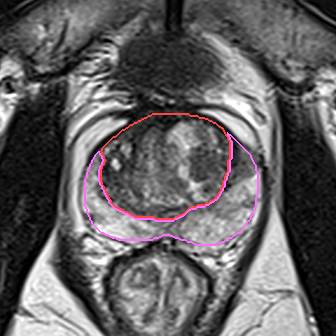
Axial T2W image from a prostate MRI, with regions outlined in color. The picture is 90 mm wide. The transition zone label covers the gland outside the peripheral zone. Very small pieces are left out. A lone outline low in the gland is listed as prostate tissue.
Outlined in magenta: the peripheral zone. The red line outlines the transition zone (TZ).
The transition zone makes up about 60% of the gland's cross-section. The peripheral zone is hyperintense to the transition zone.